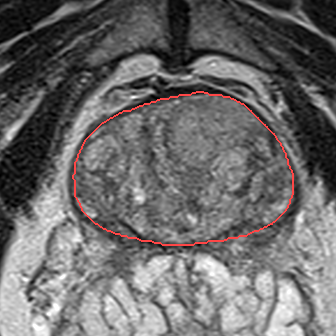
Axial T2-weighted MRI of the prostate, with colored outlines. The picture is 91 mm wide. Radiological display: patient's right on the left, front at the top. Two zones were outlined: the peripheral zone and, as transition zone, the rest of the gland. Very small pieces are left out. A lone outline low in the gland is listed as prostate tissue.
Outlines: The red line outlines the transition zone.